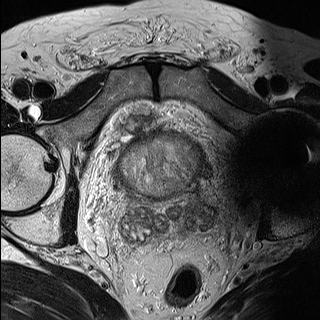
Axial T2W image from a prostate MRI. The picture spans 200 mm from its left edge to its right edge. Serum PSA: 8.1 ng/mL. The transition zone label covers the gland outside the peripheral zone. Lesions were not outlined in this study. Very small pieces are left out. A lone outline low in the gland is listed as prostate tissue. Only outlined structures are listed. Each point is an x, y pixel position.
- The transition zone (TZ) is at (161, 165).